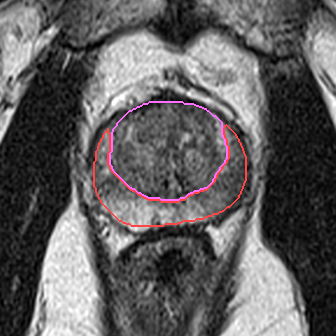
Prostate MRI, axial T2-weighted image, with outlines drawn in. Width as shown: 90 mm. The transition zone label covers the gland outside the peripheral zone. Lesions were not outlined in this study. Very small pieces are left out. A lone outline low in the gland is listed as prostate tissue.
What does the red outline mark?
The peripheral zone (PZ).
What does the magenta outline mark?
The transition zone.
This slice is at the mid-gland. On this slice the prostate is 41 mm wide and 34 mm front to back.